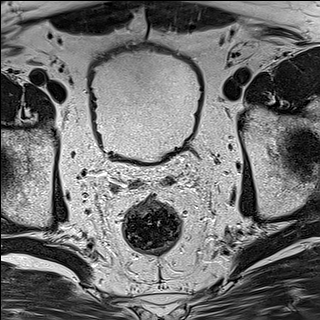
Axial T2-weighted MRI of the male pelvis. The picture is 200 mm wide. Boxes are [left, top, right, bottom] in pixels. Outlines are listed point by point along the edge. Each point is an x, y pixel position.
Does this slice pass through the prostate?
This slice does not pass through the prostate. The slice lies above the base of the gland.